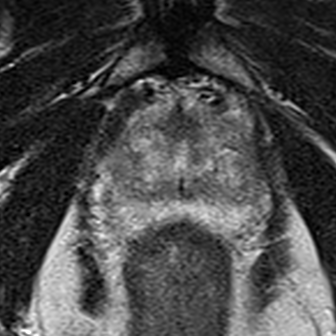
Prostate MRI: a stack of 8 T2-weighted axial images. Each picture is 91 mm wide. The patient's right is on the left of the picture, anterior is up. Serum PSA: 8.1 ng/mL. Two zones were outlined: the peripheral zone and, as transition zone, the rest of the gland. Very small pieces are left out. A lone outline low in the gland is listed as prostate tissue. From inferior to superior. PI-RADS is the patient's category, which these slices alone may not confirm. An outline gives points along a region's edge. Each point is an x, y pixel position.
Picture 1, apex. Transition zone (TZ): outline 176,104 219,107 241,123 255,161 243,197 156,208 113,192 106,177 113,138 135,116.
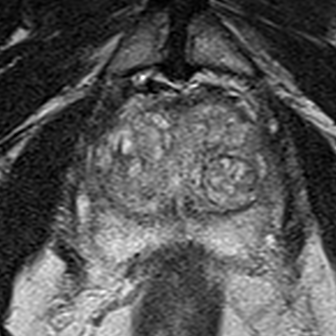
Picture 2, apex. Position of the transition zone (TZ): outline 179,96 226,99 253,121 266,152 258,192 219,218 120,216 93,185 98,135 129,108.
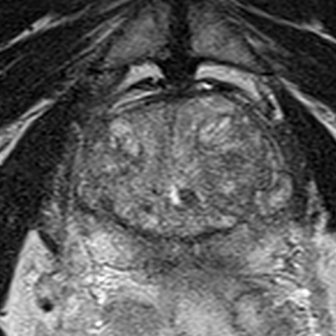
Picture 3, mid-gland. The transition zone (TZ) is at outline 190,93 231,97 264,123 288,160 281,200 235,231 191,243 91,213 76,175 99,121 137,102.
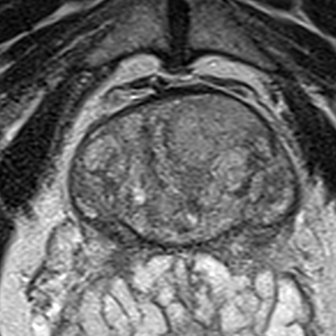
Picture 4. Transition zone (TZ): outline 196,90 244,102 276,133 295,173 288,211 247,238 194,247 141,243 95,226 73,197 83,140 123,109.
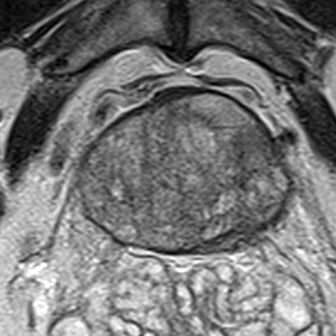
Picture 5. The transition zone (TZ) is at outline 195,92 240,104 267,133 289,179 278,217 253,240 201,255 110,235 79,199 87,154 125,116.
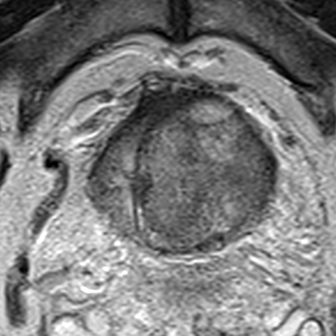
Picture 6. Position of the transition zone (TZ): outline 197,96 226,99 244,114 269,150 275,180 262,210 237,233 163,253 101,217 88,186 120,130.
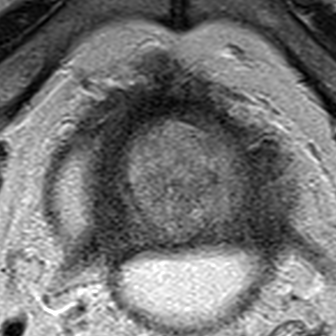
Picture 7, base. Transition zone (TZ): outline 163,115 211,122 242,158 245,197 217,230 158,237 121,188 123,142.
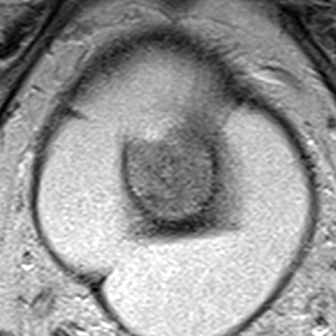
Picture 8, base. Transition zone (TZ): outline 173,132 197,139 214,171 209,197 175,223 134,199 124,168 133,142.
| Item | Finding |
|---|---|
| Gland | 59 x 48 mm (transverse x anteroposterior) on picture 3 |
| Transition zone | about 90% of the outlined gland |
| Peripheral zone | about 10% of the outlined gland |
| PI-RADS | 2 (clinically significant cancer unlikely) |